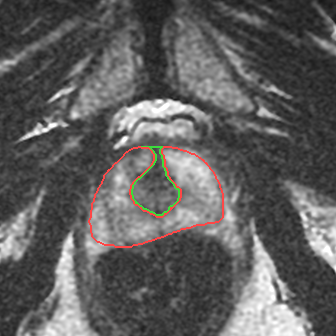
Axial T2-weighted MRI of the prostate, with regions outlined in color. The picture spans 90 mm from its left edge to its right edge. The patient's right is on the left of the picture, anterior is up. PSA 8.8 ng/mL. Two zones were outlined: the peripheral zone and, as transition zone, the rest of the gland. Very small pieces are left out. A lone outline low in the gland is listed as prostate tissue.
The red line outlines the peripheral zone. The green line outlines the transition zone (TZ).
The gland measures 36 mm transverse by 27 mm anteroposterior on this slice. The transition zone makes up about 20% of the gland's cross-section. The peripheral zone has higher T2 signal than the transition zone.